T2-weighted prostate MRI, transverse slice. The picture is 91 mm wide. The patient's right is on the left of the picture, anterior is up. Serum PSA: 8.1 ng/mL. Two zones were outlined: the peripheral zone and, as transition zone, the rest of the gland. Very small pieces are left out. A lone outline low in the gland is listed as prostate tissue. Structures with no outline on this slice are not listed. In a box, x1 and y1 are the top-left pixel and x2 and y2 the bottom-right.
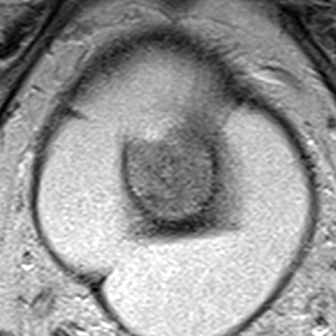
- Level: base.
- Position of the transition zone (TZ): box x1=125 y1=133 x2=213 y2=221.